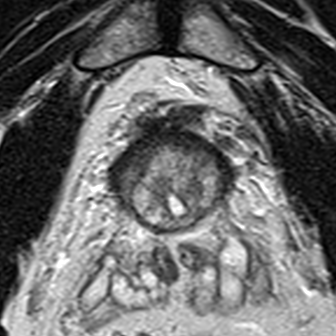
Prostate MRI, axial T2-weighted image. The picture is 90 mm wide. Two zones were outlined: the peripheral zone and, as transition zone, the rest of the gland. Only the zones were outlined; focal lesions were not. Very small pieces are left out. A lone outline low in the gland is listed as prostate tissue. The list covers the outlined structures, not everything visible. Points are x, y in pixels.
Findings: Transition zone: (170, 180).